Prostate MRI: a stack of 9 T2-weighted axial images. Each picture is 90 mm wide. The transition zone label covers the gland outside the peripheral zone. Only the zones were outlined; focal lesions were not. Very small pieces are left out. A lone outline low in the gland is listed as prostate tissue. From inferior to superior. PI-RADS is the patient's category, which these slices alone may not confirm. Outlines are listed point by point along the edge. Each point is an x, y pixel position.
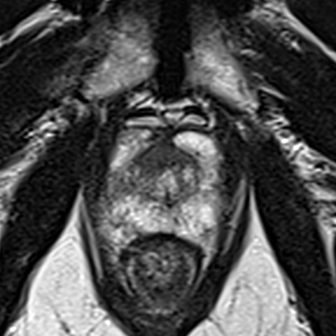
Picture 1, apex. The transition zone (TZ) is at outline (153, 129) (172, 132) (198, 167) (194, 191) (173, 204) (140, 194) (131, 180) (135, 161) (154, 146).
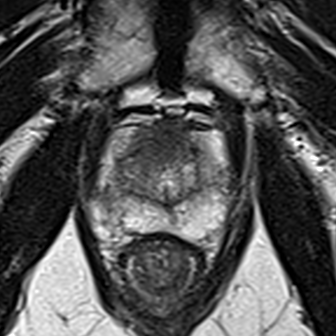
Picture 2, apex. Position of the transition zone (TZ): outline (166, 120) (191, 125) (198, 189) (182, 201) (158, 204) (119, 184) (117, 158) (138, 127).
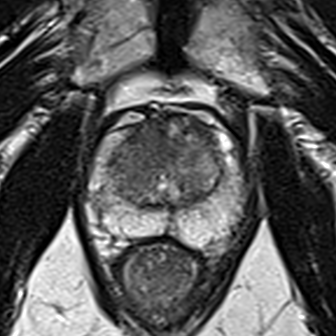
Picture 3, mid-gland. The transition zone (TZ) is at outline (159, 116) (207, 126) (222, 166) (216, 189) (179, 209) (126, 202) (109, 175) (133, 124).
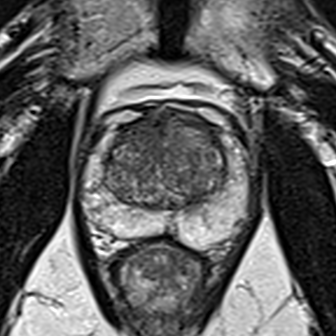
Picture 4, mid-gland. Position of the transition zone (TZ): outline (155, 113) (216, 129) (228, 171) (206, 200) (165, 213) (109, 193) (103, 163) (118, 131).
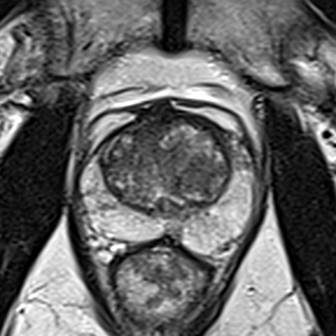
Picture 5, mid-gland. The transition zone (TZ) is at outline (150, 113) (208, 121) (231, 161) (218, 200) (183, 220) (121, 207) (102, 178) (104, 143).
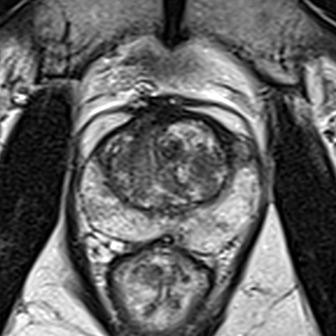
Picture 6, mid-gland. The transition zone (TZ) is at outline (154, 111) (199, 115) (223, 136) (231, 172) (217, 199) (141, 208) (114, 195) (96, 151).
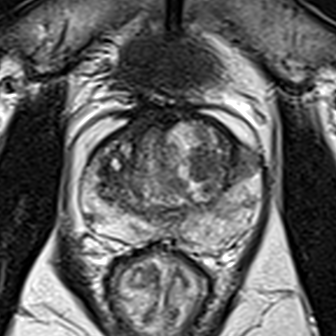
Picture 7. Position of the transition zone (TZ): outline (152, 112) (208, 117) (233, 141) (218, 200) (174, 222) (114, 209) (99, 182) (100, 147).
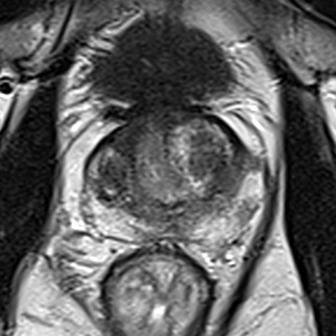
Picture 8. Position of the transition zone (TZ): outline (152, 112) (214, 119) (249, 157) (237, 191) (192, 226) (145, 223) (100, 202) (90, 186) (97, 153).
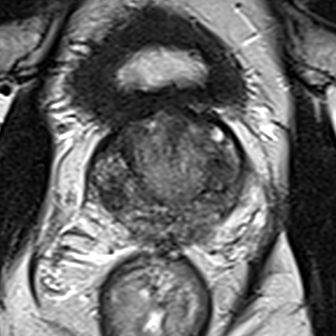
Picture 9. Transition zone (TZ): outline (154, 111) (215, 124) (237, 143) (248, 172) (244, 193) (219, 226) (156, 241) (102, 209) (89, 185) (104, 150).
{"gland": "47 x 37 mm (transverse x anteroposterior) at its widest", "transition zone": "about 60% of the outlined gland", "PI-RADS": "3 (equivocal for clinically significant cancer)"}